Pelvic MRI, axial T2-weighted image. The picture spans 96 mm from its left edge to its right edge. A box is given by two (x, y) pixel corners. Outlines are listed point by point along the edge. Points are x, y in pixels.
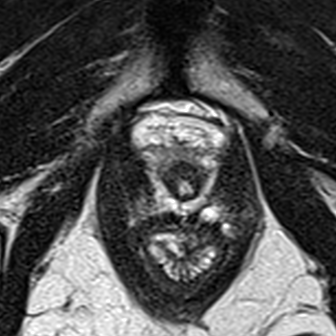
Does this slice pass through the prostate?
The prostate is not on this slice. The slice is inferior to the prostate apex.